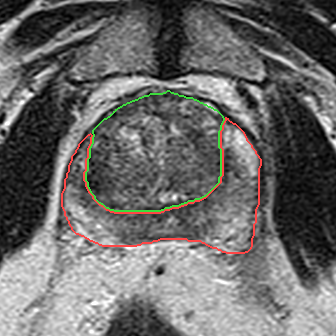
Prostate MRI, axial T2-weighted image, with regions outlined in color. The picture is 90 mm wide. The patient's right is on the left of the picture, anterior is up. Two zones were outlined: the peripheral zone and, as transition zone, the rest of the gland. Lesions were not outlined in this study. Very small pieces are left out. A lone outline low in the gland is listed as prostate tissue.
The red line outlines the peripheral zone (PZ). Green: the transition zone (TZ).
This slice is at the mid-gland. On this slice the prostate is 54 mm wide and 44 mm front to back.